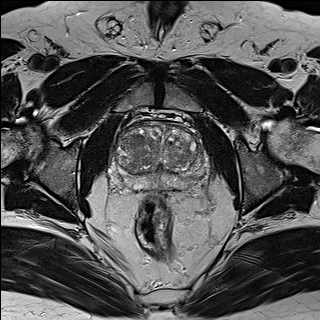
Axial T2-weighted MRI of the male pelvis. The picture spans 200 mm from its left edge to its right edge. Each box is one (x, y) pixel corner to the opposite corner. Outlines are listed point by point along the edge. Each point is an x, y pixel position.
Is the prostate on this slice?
Yes.
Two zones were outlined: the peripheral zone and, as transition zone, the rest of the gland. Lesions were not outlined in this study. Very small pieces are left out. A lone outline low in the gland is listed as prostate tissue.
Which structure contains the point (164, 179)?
The peripheral zone (PZ).
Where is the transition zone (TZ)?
(148, 146).